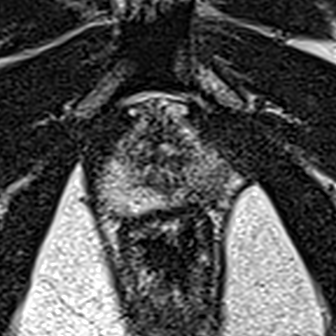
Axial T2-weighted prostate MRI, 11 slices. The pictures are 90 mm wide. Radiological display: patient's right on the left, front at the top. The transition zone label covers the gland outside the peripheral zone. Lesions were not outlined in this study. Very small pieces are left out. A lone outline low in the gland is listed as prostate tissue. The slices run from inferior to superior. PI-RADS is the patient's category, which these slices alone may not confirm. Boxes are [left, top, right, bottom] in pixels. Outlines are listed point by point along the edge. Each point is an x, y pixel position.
Picture 1, apex. Position of the peripheral zone: outline 181,123 199,131 222,159 222,192 214,200 195,205 137,214 111,212 103,200 103,175 115,154 161,191 171,191 184,178 189,157.
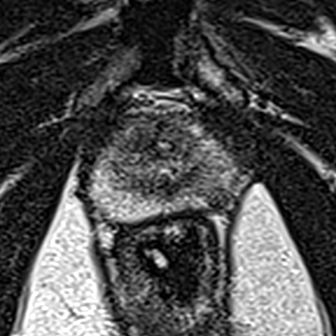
Picture 2, apex. The peripheral zone is at outline 179,116 195,123 221,146 233,168 233,195 214,207 165,212 144,219 118,219 103,214 91,197 91,175 96,159 112,140 117,141 119,149 119,168 133,184 149,191 171,191 191,182 201,167 201,153 196,143 182,131.
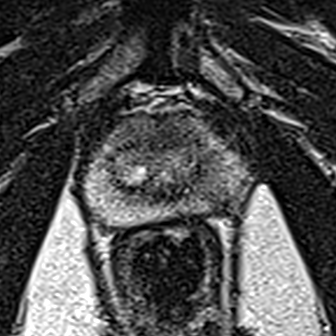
Picture 3, apex. The peripheral zone is at outline 183,118 200,121 245,163 245,188 238,200 216,212 179,219 142,223 97,219 84,197 86,175 112,133 117,134 117,145 110,168 128,193 176,195 194,186 203,173 205,155 183,126.
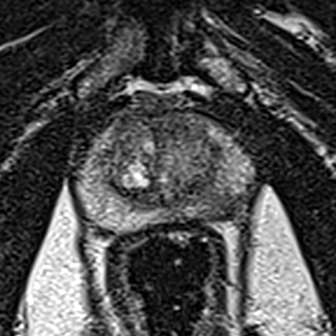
Picture 4, mid-gland. Position of the peripheral zone: outline 199,111 217,119 250,157 252,176 247,195 235,212 212,221 186,219 130,233 103,228 89,218 79,200 79,168 119,119 124,123 110,148 107,173 121,191 172,195 211,174 217,153 201,127 196,114.
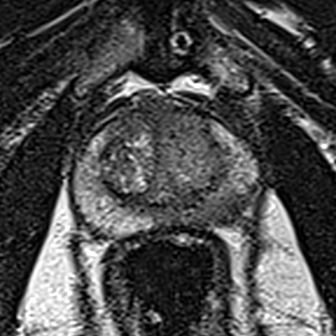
Picture 5, mid-gland. Position of the peripheral zone: outline 206,117 259,156 259,183 238,216 218,226 165,226 126,237 108,235 85,217 75,195 77,175 91,140 113,124 119,139 103,157 103,171 121,193 173,205 215,184 222,177 224,155 213,144.
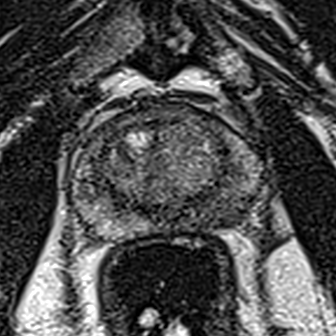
Picture 6, mid-gland. Position of the peripheral zone: outline 179,104 217,121 259,159 254,202 232,226 131,240 91,230 69,194 87,144 122,116, with a gap at outline 145,120 193,122 224,145 220,174 204,196 137,207 101,179 104,144.
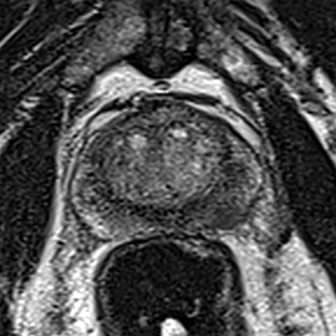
Picture 7, mid-gland. Position of the peripheral zone: outline 170,104 223,123 254,151 264,187 252,216 231,230 126,240 93,232 72,209 84,161 125,116, with a gap at outline 166,117 218,128 227,149 223,178 179,208 127,208 104,185 97,157 122,129.
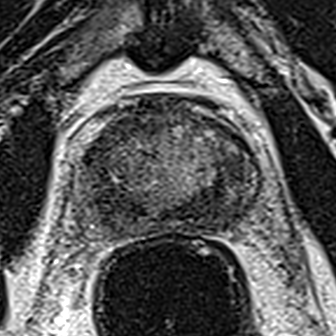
Picture 8, mid-gland. The peripheral zone is at outline 183,114 233,135 256,160 261,184 240,221 214,235 105,240 85,235 73,191 89,153 95,152 96,166 110,185 145,212 187,205 208,189 217,173 217,146 188,130.
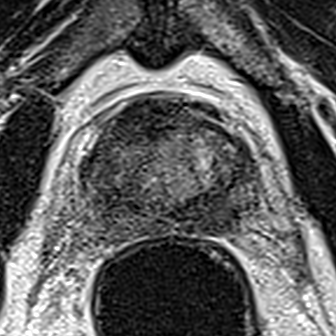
Picture 9, base. The peripheral zone is at outline 234,142 247,151 261,193 257,211 235,233 217,237 139,233 125,240 106,240 85,224 79,196 85,170 125,200 142,207 176,209 209,195 222,182.
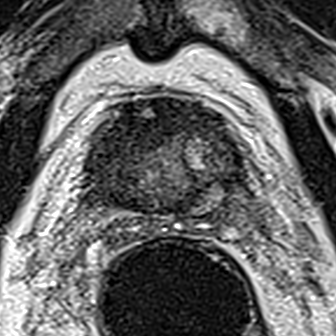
Picture 10, base. Transition zone (TZ): box [89, 109, 247, 216].
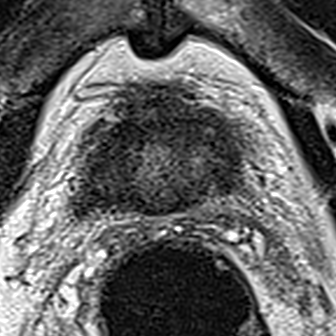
Picture 11, base. Position of the transition zone (TZ): box [89, 100, 240, 214].
- Largest cross-section: about 51 x 36 mm (transverse x anteroposterior).
- The transition zone accounts for about 55% of the outlined gland volume.
- PI-RADS category: 5, clinically significant cancer highly likely.